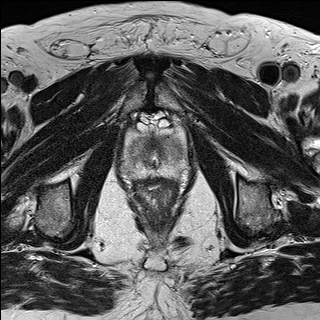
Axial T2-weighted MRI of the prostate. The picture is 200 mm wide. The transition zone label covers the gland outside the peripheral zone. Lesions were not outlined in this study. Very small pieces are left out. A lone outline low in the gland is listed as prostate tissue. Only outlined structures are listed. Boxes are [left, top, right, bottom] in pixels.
This slice is at the apex. The peripheral zone (PZ) is at box [125, 135, 186, 176]. Transition zone (TZ): box [141, 140, 166, 169]. The peripheral zone has higher T2 signal than the transition zone.